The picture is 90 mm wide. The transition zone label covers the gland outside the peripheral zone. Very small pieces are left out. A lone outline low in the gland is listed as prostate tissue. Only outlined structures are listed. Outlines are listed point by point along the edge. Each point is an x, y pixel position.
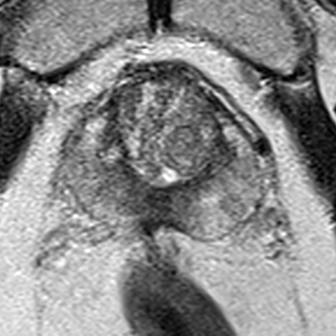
- Axial T2W image from a prostate MRI.
- This slice is at the mid-gland.
- Position of the peripheral zone (PZ): outline 124,86 115,111 119,141 127,162 151,184 190,184 217,162 222,130 204,91 245,128 262,163 262,182 252,209 236,228 194,235 166,221 115,224 96,216 75,193 68,176 75,133 101,98.
- Position of the transition zone (TZ): outline 157,75 199,84 222,119 219,164 184,188 138,179 115,134 120,90.
- On this slice the prostate is 52 mm wide and 43 mm front to back.